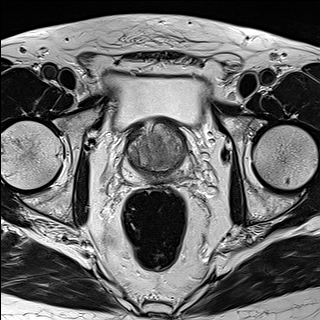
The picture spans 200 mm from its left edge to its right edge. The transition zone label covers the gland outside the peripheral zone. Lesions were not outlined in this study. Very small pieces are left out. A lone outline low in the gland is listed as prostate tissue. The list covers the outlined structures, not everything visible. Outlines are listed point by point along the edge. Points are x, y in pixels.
Findings: Axial T2-weighted MRI of the prostate. This slice is at the base. Peripheral zone (PZ): outline 185,148 191,160 191,168 188,174 180,180 160,185 134,184 129,182 123,175 122,162 127,153 131,163 140,170 162,173 175,166 182,157. The transition zone is at outline 156,123 175,130 186,151 170,171 141,172 131,164 125,152 131,142. The gland measures 43 mm transverse by 38 mm anteroposterior on this slice. The transition zone makes up about 65% of the gland's cross-section.